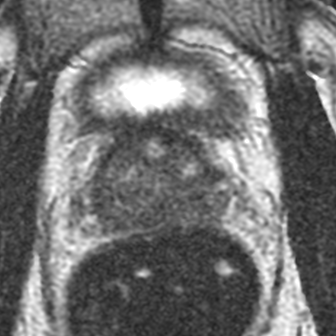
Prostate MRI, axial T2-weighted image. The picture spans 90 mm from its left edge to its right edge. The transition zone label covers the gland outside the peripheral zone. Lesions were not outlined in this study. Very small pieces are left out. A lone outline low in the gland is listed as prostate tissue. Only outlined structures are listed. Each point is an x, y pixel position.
This slice is at the base. The transition zone is at (152, 176).